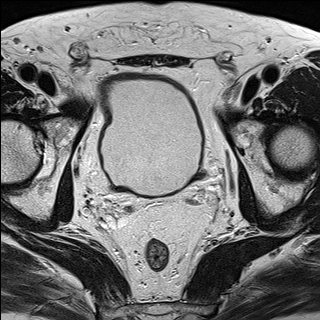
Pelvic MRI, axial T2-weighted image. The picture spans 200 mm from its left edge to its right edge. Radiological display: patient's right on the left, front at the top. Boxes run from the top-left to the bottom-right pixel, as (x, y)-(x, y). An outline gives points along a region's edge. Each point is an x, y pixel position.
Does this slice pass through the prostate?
No. The slice is superior to the prostate base.